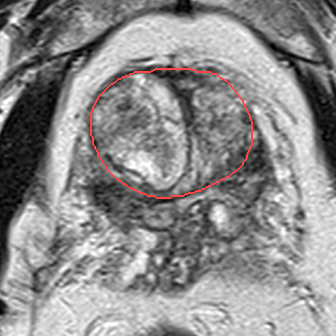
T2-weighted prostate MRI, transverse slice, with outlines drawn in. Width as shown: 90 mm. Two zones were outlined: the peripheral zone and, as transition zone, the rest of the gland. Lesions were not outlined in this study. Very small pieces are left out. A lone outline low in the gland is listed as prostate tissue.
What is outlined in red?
The transition zone.